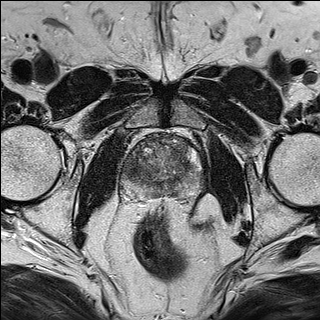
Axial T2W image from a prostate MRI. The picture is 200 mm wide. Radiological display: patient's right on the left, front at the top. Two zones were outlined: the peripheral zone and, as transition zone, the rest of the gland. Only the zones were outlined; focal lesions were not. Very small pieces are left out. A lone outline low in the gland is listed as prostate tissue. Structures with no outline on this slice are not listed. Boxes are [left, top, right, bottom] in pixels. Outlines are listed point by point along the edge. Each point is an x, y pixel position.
This slice is at the mid-gland. The peripheral zone is at outline 174,137 188,140 201,153 206,173 206,181 202,191 194,198 164,196 145,200 131,198 123,193 118,177 128,156 133,176 140,182 148,185 169,183 186,171 187,162 182,156 181,150 174,144. Transition zone: box [128, 134, 187, 185]. The gland measures 55 mm transverse by 41 mm anteroposterior on this slice. About 50% of the gland's area here is transition zone.